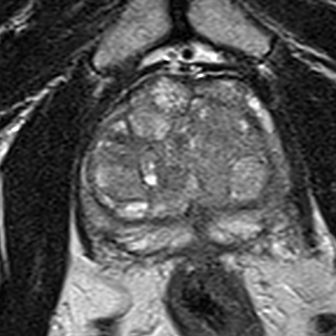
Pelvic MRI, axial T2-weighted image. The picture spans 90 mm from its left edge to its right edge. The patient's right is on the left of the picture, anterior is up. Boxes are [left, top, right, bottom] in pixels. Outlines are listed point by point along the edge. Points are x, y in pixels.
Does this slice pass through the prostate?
Yes.
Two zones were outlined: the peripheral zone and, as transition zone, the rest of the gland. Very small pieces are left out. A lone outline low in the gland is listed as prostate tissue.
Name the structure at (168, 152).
The transition zone.
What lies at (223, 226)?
The peripheral zone (PZ).
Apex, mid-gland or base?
Mid-gland.